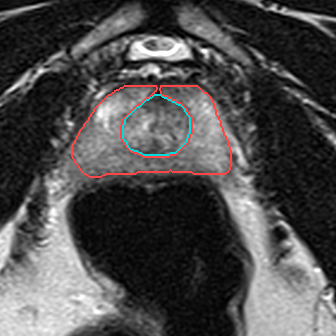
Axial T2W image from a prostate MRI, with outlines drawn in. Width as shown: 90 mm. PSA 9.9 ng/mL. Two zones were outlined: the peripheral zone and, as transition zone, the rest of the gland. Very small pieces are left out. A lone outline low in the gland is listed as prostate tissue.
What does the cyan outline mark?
The transition zone (TZ).
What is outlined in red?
The peripheral zone (PZ).
Level: apex.